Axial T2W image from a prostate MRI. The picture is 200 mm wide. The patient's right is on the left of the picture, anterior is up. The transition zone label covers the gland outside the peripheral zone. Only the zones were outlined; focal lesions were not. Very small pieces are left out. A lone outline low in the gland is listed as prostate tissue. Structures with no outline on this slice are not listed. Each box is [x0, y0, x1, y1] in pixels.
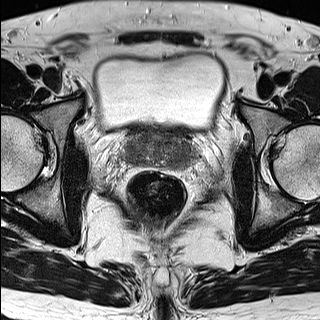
The slice passes through the prostate at the base. Position of the transition zone: box [127, 134, 191, 167].